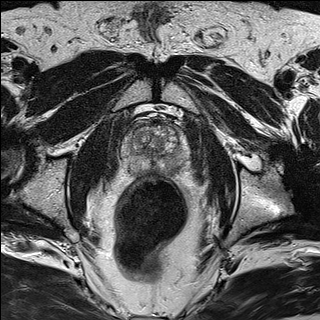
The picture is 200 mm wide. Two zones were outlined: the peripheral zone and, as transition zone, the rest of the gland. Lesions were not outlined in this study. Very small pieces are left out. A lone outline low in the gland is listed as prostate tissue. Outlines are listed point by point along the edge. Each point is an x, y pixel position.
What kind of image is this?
T2-weighted prostate MRI, transverse slice.
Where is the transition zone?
Outline 150,121 172,122 178,132 178,148 162,159 143,159 131,150 129,132 136,125.
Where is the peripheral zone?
Outline 175,125 184,132 188,144 188,155 181,166 162,174 140,174 127,166 122,156 122,144 128,134 134,155 144,159 161,159 172,153 179,145.